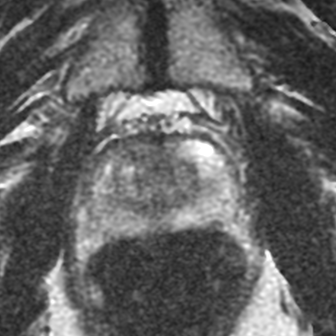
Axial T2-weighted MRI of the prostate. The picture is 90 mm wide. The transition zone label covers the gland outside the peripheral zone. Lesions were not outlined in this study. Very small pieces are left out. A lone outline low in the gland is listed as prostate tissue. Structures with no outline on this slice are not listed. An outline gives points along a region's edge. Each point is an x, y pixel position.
This slice is at the mid-gland. Peripheral zone (PZ): outline 186,134 204,136 220,146 233,164 239,187 235,218 215,226 156,235 87,237 81,209 91,165 121,141 142,144 142,150 116,167 112,187 119,198 145,210 172,210 192,200 198,182 196,170 174,154. Position of the transition zone (TZ): outline 141,139 175,140 176,155 197,169 199,183 189,205 144,211 114,195 115,166 140,150. On this slice the prostate is 42 mm wide and 28 mm front to back.